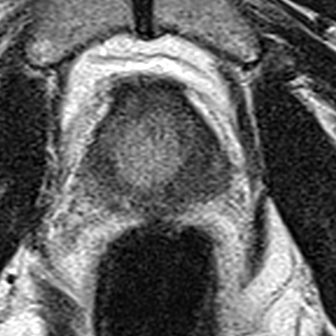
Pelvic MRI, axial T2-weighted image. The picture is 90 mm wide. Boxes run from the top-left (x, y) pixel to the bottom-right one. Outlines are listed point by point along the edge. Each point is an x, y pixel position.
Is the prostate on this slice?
Yes.
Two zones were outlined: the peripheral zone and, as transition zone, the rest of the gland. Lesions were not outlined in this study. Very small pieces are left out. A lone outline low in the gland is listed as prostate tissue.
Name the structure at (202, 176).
The peripheral zone.
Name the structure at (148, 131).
The transition zone (TZ).